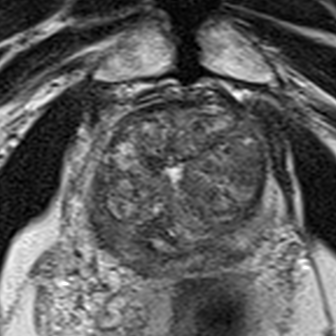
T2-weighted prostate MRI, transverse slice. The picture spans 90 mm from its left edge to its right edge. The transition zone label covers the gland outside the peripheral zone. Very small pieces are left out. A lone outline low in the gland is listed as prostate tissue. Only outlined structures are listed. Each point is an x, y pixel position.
- Peripheral zone (PZ): (235, 242).
- Position of the transition zone: (176, 179).
- The gland measures 48 mm transverse by 44 mm anteroposterior on this slice.
- About 80% of the gland's area here is transition zone.